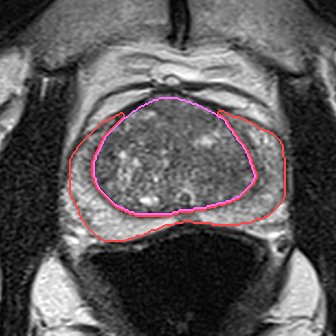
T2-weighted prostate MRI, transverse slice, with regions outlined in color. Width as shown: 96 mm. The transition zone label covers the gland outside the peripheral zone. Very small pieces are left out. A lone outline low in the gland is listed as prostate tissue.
The red line outlines the peripheral zone. Magenta: the transition zone.
The slice passes through the prostate at the mid-gland. The gland measures 62 mm transverse by 41 mm anteroposterior on this slice.